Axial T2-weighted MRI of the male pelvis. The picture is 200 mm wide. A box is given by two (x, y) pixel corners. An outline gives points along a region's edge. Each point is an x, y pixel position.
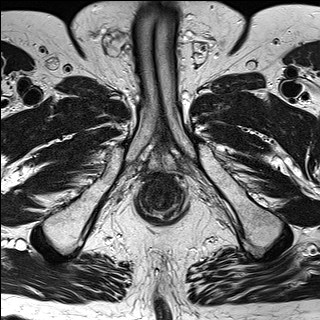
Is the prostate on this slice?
No. The slice is inferior to the prostate apex.